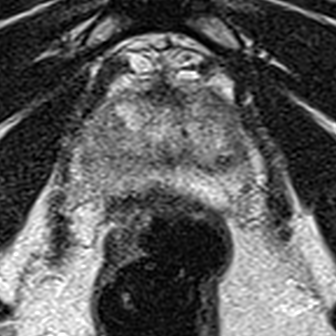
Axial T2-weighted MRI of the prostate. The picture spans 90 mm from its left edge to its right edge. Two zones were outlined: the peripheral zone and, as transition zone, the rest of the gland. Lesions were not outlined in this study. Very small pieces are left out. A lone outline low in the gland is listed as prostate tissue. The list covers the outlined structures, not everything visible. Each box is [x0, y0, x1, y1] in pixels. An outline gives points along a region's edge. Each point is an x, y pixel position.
- This slice is at the apex.
- Peripheral zone: outline 95,121 96,142 103,156 123,169 162,165 207,169 231,152 237,138 248,156 248,181 240,195 226,204 206,204 172,189 135,197 111,195 91,180 84,161 84,136.
- Transition zone (TZ): box [96, 90, 236, 169].
- On this slice the prostate is 44 mm wide and 31 mm front to back.